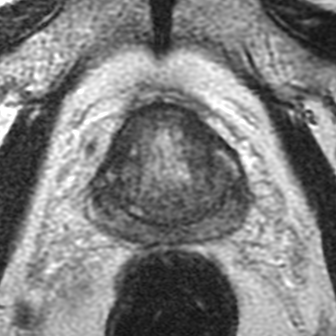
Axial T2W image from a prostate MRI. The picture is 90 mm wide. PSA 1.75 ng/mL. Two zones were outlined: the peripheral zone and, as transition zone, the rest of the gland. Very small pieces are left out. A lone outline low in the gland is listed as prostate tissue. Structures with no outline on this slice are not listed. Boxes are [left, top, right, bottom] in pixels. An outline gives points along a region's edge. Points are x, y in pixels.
Findings: Level: mid-gland. Position of the peripheral zone: outline 221,142 235,152 243,166 248,190 247,215 231,232 203,240 142,243 107,234 90,218 90,191 158,225 193,221 211,212 218,177 216,154. Transition zone: box [91, 106, 222, 225]. On this slice the prostate is 43 mm wide and 37 mm front to back. About 65% of the gland's area here is transition zone.